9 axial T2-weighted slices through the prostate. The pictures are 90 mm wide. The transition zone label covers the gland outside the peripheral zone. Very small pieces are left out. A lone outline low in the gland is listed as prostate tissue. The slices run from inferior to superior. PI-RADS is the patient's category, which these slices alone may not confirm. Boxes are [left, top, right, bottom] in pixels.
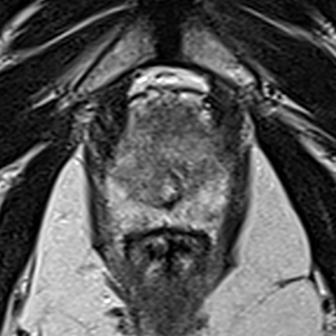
Picture 1, apex. Transition zone: box [108, 109, 226, 207].
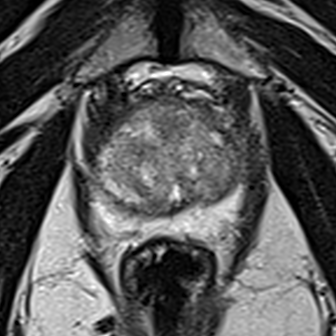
Picture 2, apex. Transition zone: box [92, 97, 243, 214].
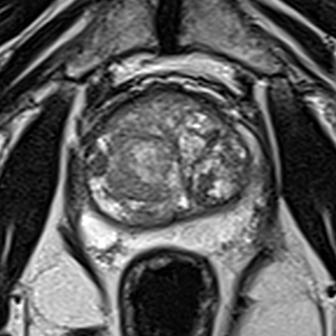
Picture 3, apex. Transition zone: box [77, 88, 252, 228].
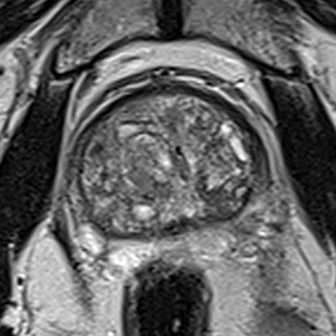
Picture 4, mid-gland. Transition zone: box [77, 95, 262, 239].
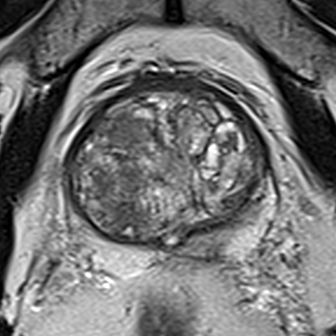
Picture 5, mid-gland. Transition zone: box [68, 81, 271, 246].
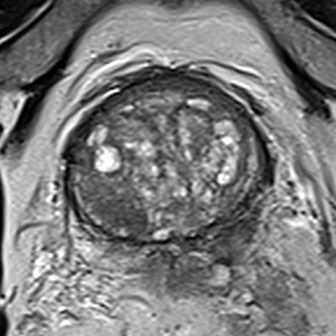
Picture 6. Position of the transition zone: box [68, 76, 266, 242].
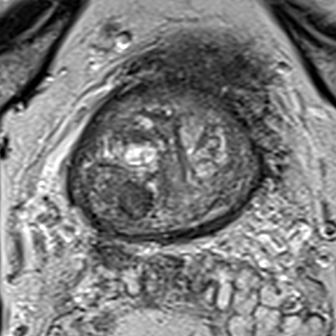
Picture 7. Transition zone: box [70, 81, 262, 235].
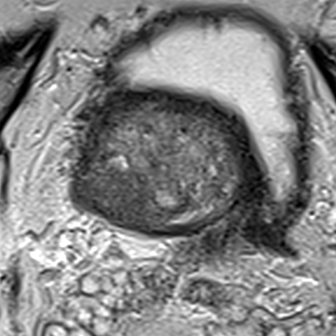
Picture 8, base. Position of the transition zone: box [82, 99, 243, 235].
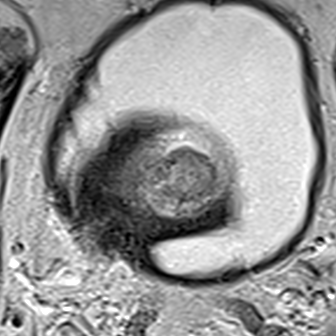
Picture 9, base. Position of the transition zone: box [119, 127, 234, 218].
{"gland": "56 x 53 mm (transverse x anteroposterior) on picture 5", "transition zone": "about 85% of the outlined gland", "PI-RADS": "3 (equivocal for clinically significant cancer)"}